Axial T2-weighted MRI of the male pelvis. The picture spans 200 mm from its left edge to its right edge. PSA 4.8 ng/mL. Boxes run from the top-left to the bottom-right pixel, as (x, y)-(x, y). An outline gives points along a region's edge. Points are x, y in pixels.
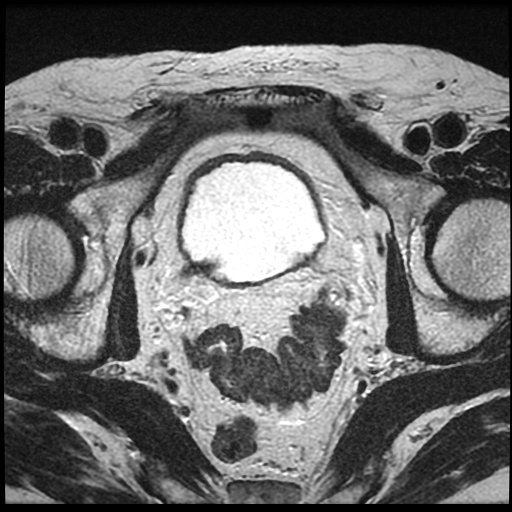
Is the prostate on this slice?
This slice does not pass through the prostate. The slice lies above the base of the gland.